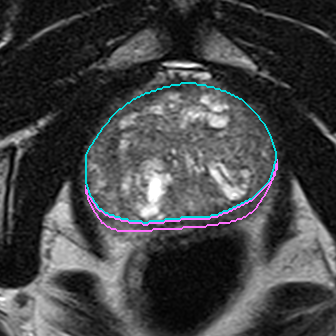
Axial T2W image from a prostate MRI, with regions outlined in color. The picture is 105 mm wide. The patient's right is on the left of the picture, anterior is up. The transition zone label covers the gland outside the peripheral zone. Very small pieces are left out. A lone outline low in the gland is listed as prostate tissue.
The magenta line outlines the peripheral zone (PZ). Cyan: the transition zone.
On this slice the prostate is 61 mm wide and 47 mm front to back. The transition zone makes up about 90% of the gland's cross-section.